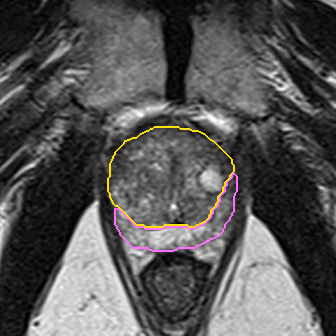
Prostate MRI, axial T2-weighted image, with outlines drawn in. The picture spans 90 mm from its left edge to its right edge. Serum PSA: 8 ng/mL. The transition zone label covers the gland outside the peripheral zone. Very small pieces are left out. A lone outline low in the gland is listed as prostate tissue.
Magenta: the peripheral zone. The yellow line outlines the transition zone.
Level: apex. The gland measures 35 mm transverse by 34 mm anteroposterior on this slice. The peripheral zone has higher T2 signal than the transition zone.